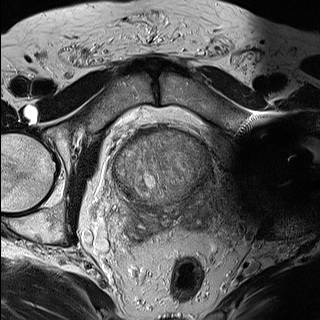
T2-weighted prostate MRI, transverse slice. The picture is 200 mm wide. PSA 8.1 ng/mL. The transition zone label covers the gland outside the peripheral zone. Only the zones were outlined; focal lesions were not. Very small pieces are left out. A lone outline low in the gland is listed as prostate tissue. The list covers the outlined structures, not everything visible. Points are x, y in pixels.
Position of the transition zone (TZ): (159, 169).